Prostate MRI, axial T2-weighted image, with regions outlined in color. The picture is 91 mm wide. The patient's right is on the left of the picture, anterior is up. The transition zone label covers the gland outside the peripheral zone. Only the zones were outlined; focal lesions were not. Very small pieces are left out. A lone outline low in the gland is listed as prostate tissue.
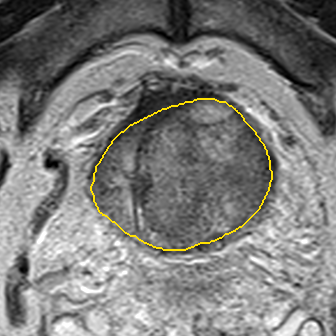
Outlines: The yellow line outlines the transition zone.